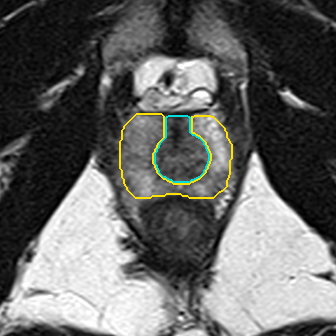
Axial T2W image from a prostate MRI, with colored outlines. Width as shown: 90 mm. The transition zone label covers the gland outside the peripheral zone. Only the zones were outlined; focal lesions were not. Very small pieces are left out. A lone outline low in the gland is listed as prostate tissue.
Yellow: the peripheral zone (PZ). Outlined in cyan: the transition zone (TZ).
On this slice the prostate is 31 mm wide and 23 mm front to back. The transition zone makes up about 30% of the gland's cross-section. The peripheral zone has higher T2 signal than the transition zone.